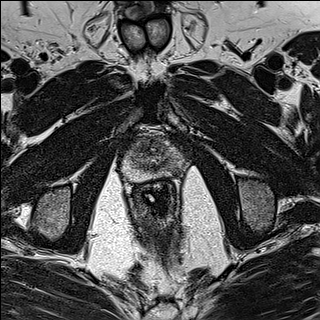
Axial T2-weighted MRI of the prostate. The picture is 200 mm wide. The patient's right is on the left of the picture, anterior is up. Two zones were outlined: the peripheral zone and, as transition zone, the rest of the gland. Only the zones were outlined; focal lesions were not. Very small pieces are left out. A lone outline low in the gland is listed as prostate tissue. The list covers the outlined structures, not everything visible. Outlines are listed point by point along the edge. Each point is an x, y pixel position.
Findings: This slice is at the apex. Peripheral zone (PZ): outline (159, 137) (167, 140) (178, 150) (183, 159) (183, 171) (175, 176) (154, 178) (145, 181) (127, 179) (122, 172) (122, 162) (124, 155) (132, 147) (134, 159) (140, 166) (147, 169) (156, 169) (165, 165) (169, 159) (169, 153) (161, 144). Transition zone (TZ): outline (145, 136) (159, 137) (167, 148) (169, 160) (165, 166) (146, 169) (135, 162) (132, 146) (139, 138). The transition zone makes up about 45% of the gland's cross-section. The peripheral zone is hyperintense to the transition zone.